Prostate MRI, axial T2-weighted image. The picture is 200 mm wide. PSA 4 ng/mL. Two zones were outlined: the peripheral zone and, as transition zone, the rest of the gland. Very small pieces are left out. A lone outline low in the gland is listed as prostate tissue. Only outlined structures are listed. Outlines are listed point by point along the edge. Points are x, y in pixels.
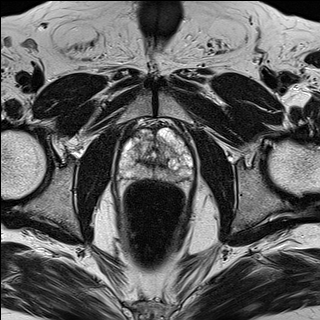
The peripheral zone is at outline (154, 128) (169, 128) (183, 139) (193, 161) (188, 179) (167, 183) (154, 177) (124, 179) (120, 176) (119, 159) (126, 141) (140, 130), except outline (149, 140) (161, 141) (175, 152) (166, 168) (145, 167) (136, 162) (135, 151). Transition zone: outline (149, 140) (161, 141) (175, 152) (166, 168) (145, 167) (136, 162) (135, 151). The gland measures 46 mm transverse by 34 mm anteroposterior on this slice. About 25% of the gland's area here is transition zone. The peripheral zone is hyperintense to the transition zone.